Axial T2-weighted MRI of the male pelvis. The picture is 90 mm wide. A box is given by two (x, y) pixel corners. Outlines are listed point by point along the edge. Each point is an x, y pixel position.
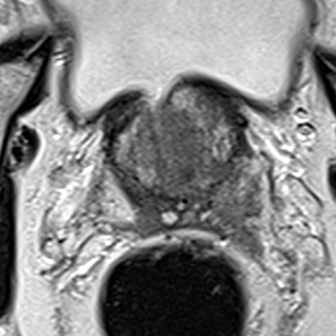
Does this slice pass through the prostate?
Yes.
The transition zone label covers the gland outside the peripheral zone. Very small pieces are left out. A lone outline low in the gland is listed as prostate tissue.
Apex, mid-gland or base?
Base.
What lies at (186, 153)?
The transition zone.